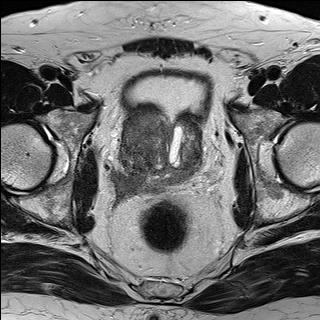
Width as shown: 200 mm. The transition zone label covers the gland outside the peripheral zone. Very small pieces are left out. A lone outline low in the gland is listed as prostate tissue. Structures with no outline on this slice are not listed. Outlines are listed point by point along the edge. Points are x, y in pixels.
Findings: Axial T2-weighted MRI of the prostate. Position of the peripheral zone (PZ): outline 124,146 126,156 130,163 135,168 148,175 172,177 185,174 191,171 197,165 200,157 199,168 198,171 189,179 165,188 142,193 125,192 118,187 115,180. Transition zone: outline 145,109 185,118 197,127 200,156 192,171 158,177 144,174 130,164 123,145 124,129 134,115.